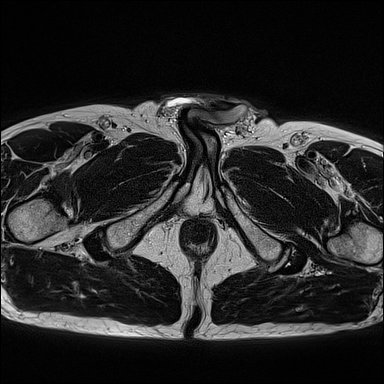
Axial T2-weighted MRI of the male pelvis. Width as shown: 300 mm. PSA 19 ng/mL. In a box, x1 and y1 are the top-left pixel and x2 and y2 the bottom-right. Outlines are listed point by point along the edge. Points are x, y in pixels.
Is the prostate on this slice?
The prostate is not on this slice. The slice lies below the apex of the gland.